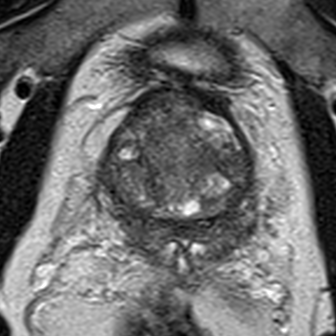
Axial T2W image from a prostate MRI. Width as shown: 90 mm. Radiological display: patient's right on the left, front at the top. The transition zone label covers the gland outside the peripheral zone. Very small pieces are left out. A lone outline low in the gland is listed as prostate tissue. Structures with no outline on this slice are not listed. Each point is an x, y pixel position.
Level: mid-gland. The peripheral zone (PZ) is at (224, 234). The transition zone is at (178, 159).